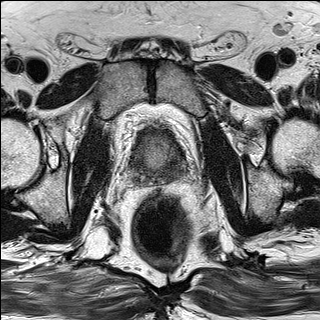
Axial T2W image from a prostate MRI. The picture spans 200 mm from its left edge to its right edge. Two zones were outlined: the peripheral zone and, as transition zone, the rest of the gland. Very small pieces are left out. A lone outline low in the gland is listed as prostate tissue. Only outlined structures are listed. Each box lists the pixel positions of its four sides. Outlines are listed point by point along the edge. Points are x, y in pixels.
Level: base. The peripheral zone (PZ) is at outline (176, 145) (187, 165) (187, 170) (185, 174) (179, 180) (170, 183) (150, 186) (138, 185) (132, 181) (129, 173) (129, 167) (132, 160) (133, 152) (136, 165) (142, 172) (156, 173) (168, 170) (177, 163) (179, 154). The transition zone is at box left=134, top=130, right=179, bottom=173. The gland measures 36 mm transverse by 35 mm anteroposterior on this slice. About 65% of the gland's area here is transition zone.